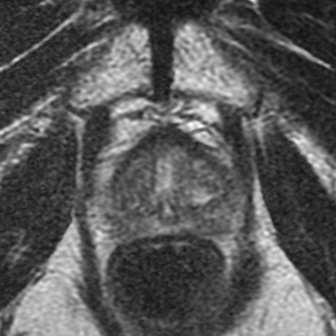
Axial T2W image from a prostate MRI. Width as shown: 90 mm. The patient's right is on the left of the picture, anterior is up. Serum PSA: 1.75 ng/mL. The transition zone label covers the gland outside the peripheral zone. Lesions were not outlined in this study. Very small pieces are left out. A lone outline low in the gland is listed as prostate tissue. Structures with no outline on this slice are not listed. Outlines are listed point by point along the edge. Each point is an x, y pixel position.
- Position of the peripheral zone: outline 224,164 237,179 238,196 231,216 216,228 174,224 119,232 111,229 101,217 97,187 106,172 109,191 122,208 138,215 151,215 165,208 193,209 205,205 222,185.
- Position of the transition zone (TZ): outline 158,128 186,134 223,161 223,186 206,206 137,216 111,198 106,170.
- About 70% of the gland's area here is transition zone.